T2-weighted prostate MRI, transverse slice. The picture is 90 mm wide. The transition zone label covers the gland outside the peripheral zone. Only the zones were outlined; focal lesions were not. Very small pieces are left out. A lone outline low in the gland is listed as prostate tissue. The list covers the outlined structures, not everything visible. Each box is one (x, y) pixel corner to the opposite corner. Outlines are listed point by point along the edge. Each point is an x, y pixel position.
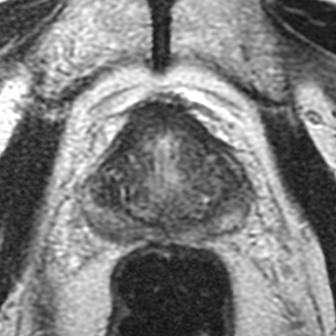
Findings: This slice is at the mid-gland. The peripheral zone is at outline 238,183 243,194 244,215 241,222 227,232 152,237 142,235 136,240 119,241 100,234 87,218 84,209 84,193 89,184 94,198 106,210 126,213 148,224 155,224 169,216 213,213 225,205. Position of the transition zone (TZ): box (90, 104) to (238, 224). About 75% of the gland's area here is transition zone.